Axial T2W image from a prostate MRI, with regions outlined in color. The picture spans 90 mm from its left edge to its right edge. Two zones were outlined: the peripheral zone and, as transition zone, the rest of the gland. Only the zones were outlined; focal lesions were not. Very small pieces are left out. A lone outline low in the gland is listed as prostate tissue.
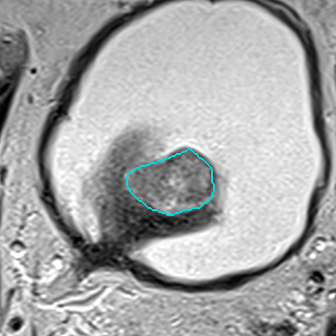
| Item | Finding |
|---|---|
| Cyan | transition zone (TZ) |
Level: base.